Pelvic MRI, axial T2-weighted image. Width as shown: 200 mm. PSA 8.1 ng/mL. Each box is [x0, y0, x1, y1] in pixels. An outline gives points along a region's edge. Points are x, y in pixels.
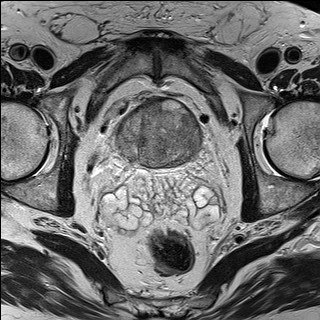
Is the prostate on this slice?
Yes.
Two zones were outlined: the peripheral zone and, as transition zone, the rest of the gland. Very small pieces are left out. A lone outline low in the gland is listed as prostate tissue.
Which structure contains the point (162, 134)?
The transition zone (TZ).